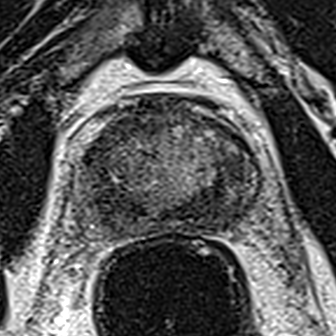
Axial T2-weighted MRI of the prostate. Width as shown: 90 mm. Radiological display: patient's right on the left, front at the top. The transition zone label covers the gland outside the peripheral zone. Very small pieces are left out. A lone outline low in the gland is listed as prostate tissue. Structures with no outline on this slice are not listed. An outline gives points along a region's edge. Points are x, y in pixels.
{"peripheral zone": "outline 183,114 233,135 256,160 261,184 240,221 214,235 105,240 85,235 73,191 89,153 95,152 96,166 110,185 145,212 187,205 208,189 217,173 217,146 188,130", "transition zone (TZ)": "outline 138,111 181,115 218,145 218,174 188,206 144,213 95,167 97,145", "gland size": "51 x 34 mm (transverse x anteroposterior)"}